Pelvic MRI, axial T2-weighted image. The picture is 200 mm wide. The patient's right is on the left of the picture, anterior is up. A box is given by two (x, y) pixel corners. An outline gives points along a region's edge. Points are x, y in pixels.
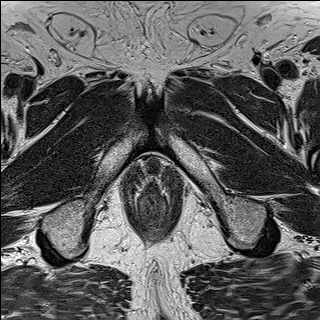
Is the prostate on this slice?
This slice does not pass through the prostate. The slice lies below the apex of the gland.